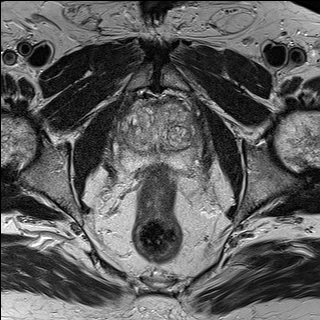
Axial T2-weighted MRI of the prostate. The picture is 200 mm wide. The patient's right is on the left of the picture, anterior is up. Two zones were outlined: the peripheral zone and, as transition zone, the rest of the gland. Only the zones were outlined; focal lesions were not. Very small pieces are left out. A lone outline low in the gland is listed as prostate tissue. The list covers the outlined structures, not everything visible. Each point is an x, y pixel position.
Findings: Peripheral zone (PZ): (180, 160). Transition zone (TZ): (163, 126). On this slice the prostate is 48 mm wide and 44 mm front to back. About 70% of the gland's area here is transition zone.